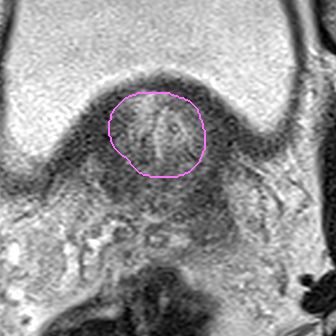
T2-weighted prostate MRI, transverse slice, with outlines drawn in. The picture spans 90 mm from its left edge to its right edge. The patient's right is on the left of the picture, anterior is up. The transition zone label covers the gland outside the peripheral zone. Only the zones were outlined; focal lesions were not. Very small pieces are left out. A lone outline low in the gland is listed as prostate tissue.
{"magenta": "transition zone"}